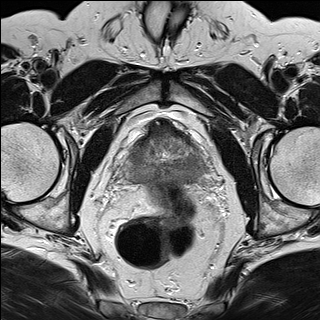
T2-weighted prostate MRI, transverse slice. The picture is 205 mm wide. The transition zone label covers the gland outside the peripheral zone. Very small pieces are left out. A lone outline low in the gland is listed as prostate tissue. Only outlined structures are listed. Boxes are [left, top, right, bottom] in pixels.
- Peripheral zone: box [127, 144, 202, 183].
- Position of the transition zone (TZ): box [138, 125, 193, 165].
- About 45% of the gland's area here is transition zone.